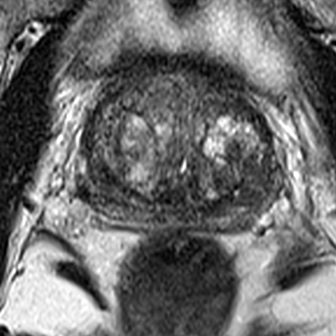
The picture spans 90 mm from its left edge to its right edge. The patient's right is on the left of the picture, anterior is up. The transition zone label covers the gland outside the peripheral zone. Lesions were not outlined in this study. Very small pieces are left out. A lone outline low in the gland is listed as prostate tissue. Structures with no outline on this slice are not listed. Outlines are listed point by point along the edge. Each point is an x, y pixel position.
Prostate MRI, axial T2-weighted image. Peripheral zone (PZ): outline 84,146 95,151 113,181 169,209 194,209 220,201 258,168 267,149 265,167 270,185 256,208 225,232 149,230 122,225 96,211 86,196. The transition zone (TZ) is at outline 164,72 228,89 266,134 259,169 216,205 165,209 111,182 82,145 109,96.